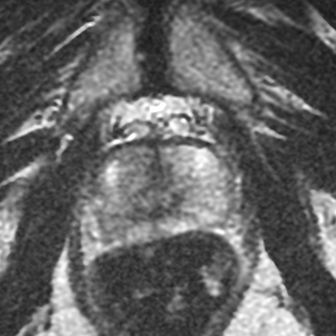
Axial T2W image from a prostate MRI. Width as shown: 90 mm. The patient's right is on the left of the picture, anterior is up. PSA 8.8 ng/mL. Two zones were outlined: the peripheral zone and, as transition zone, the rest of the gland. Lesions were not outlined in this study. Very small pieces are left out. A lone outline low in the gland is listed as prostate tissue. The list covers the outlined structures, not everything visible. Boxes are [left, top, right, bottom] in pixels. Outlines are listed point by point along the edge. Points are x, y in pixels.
- The peripheral zone is at box [83, 140, 236, 239].
- Position of the transition zone: outline 147,141 157,142 161,159 179,174 185,185 180,200 169,208 143,204 134,195 138,178 156,154.
- On this slice the prostate is 41 mm wide and 27 mm front to back.
- The peripheral zone is hyperintense to the transition zone.